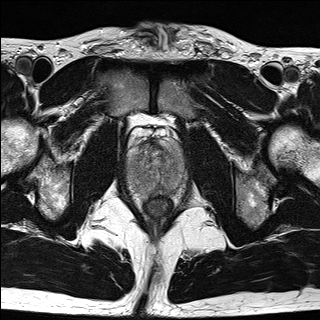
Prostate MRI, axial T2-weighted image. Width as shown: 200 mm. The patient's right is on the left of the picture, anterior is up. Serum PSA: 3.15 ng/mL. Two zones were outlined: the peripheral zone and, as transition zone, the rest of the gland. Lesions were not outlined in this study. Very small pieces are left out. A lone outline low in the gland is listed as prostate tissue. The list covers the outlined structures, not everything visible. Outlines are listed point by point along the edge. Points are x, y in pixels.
{"level": "mid-gland", "peripheral zone": "outline 164,137 176,139 183,147 186,176 183,193 178,197 153,196 140,198 134,196 127,180 127,155 129,148 150,141 150,145 139,155 138,166 147,178 161,180 176,168 173,159 158,145 158,139", "transition zone (TZ)": "outline 156,139 176,163 173,173 162,180 146,178 138,167 139,154"}